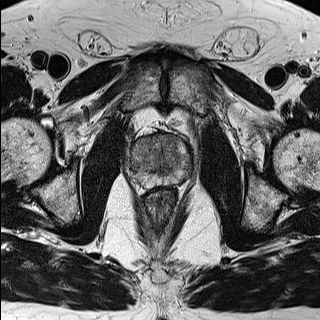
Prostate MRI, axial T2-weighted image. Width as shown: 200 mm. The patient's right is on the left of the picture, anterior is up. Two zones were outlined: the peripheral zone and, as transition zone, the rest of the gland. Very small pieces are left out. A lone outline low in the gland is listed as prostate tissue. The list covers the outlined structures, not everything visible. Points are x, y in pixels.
The peripheral zone (PZ) is at (182, 168). Transition zone: (159, 153). On this slice the prostate is 38 mm wide and 33 mm front to back. The transition zone makes up about 50% of the gland's cross-section. The peripheral zone is hyperintense to the transition zone.